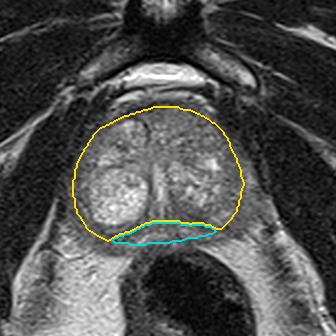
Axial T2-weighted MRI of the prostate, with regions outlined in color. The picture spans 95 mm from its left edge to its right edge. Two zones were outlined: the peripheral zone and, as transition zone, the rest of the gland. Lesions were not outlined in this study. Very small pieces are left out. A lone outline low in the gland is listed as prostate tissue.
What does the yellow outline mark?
The transition zone.
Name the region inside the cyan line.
The peripheral zone.
This slice is at the apex. The transition zone makes up about 90% of the gland's cross-section.